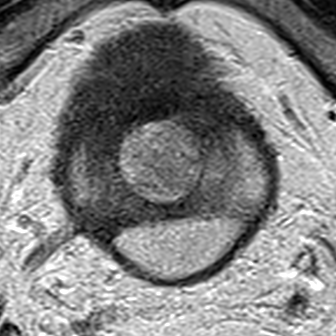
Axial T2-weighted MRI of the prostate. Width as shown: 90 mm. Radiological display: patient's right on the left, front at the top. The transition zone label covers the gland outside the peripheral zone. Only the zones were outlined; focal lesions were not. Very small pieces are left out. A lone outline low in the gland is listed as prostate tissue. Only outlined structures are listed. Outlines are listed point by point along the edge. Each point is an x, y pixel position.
Findings: The slice passes through the prostate at the base. The transition zone is at outline (148, 116) (183, 124) (203, 154) (193, 190) (168, 205) (139, 200) (118, 173) (123, 136).